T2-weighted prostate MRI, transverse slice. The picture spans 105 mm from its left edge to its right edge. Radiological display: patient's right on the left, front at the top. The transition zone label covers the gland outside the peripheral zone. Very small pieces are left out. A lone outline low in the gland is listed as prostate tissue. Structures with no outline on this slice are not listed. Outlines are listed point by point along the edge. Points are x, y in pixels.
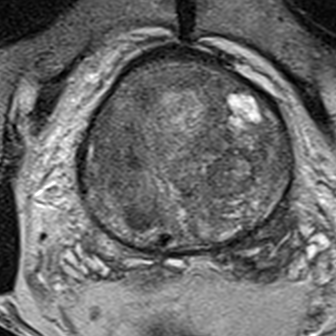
- Position of the transition zone: outline 155,51 218,59 269,104 283,130 290,161 285,194 260,225 234,241 202,251 131,245 109,235 90,206 80,162 88,124 108,88.